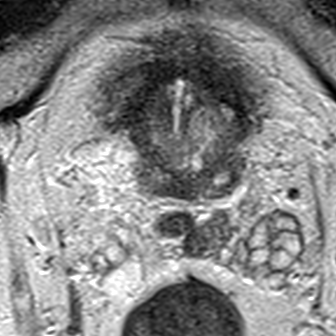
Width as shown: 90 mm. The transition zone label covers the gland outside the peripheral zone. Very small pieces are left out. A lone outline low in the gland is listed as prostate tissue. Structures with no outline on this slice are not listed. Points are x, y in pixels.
Prostate MRI, axial T2-weighted image. Level: base. Position of the transition zone: (186, 129).